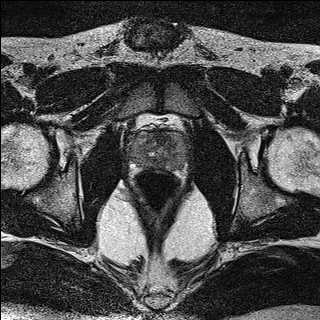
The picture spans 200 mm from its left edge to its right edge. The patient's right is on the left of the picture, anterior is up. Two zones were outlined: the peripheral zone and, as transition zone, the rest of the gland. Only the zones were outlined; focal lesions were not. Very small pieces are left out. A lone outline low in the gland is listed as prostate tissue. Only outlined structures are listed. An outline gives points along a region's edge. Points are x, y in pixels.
Prostate MRI, axial T2-weighted image. This slice is at the mid-gland. Peripheral zone (PZ): outline (163, 130) (175, 130) (184, 138) (186, 146) (186, 159) (183, 166) (180, 169) (172, 169) (165, 166) (139, 165) (134, 163) (131, 157) (131, 148) (137, 134) (140, 132) (149, 132) (150, 140) (143, 146) (142, 151) (150, 159) (155, 162) (161, 162) (173, 154) (175, 145) (168, 135). Position of the transition zone (TZ): outline (154, 130) (166, 132) (175, 144) (173, 155) (162, 162) (152, 161) (141, 152) (150, 139) (149, 132).